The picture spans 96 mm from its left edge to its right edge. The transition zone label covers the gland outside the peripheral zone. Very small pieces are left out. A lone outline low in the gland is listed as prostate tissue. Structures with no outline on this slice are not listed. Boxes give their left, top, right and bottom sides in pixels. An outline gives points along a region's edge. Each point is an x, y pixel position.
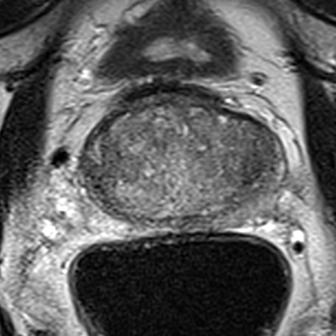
Axial T2-weighted MRI of the prostate. The slice passes through the prostate at the mid-gland. Peripheral zone: outline (265, 126) (277, 136) (282, 146) (280, 181) (273, 195) (253, 213) (222, 224) (162, 226) (131, 222) (109, 213) (89, 193) (84, 180) (84, 149) (89, 146) (89, 170) (102, 192) (116, 204) (136, 213) (152, 215) (182, 215) (207, 209) (244, 195) (266, 175) (273, 161) (273, 146) (264, 132). Transition zone (TZ): box left=89, top=94, right=273, bottom=215. On this slice the prostate is 56 mm wide and 38 mm front to back. The transition zone makes up about 80% of the gland's cross-section.